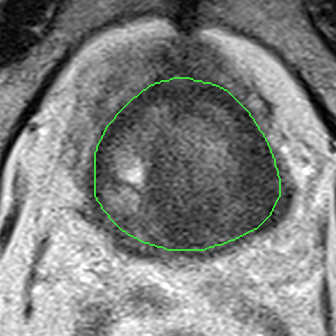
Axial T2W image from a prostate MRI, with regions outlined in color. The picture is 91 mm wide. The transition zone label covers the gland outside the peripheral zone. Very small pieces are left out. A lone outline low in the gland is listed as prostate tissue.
{"green": "transition zone (TZ)"}